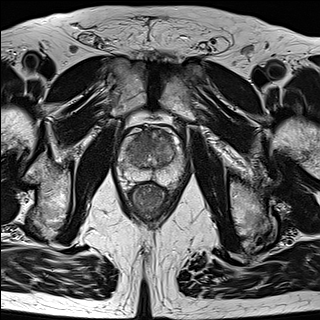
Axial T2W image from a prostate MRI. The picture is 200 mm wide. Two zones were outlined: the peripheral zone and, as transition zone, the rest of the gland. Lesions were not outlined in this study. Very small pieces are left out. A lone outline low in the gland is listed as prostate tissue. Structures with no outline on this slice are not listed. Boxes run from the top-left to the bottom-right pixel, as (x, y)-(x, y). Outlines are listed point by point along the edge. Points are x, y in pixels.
The peripheral zone is at outline (134, 134) (137, 134) (137, 138) (130, 144) (127, 154) (131, 162) (140, 168) (156, 169) (171, 161) (175, 151) (169, 134) (178, 139) (184, 155) (184, 167) (181, 175) (175, 182) (170, 185) (162, 185) (152, 179) (132, 180) (124, 175) (119, 165) (120, 151) (124, 141). Transition zone (TZ): box (127, 130)-(175, 169). On this slice the prostate is 41 mm wide and 34 mm front to back. The peripheral zone has higher T2 signal than the transition zone.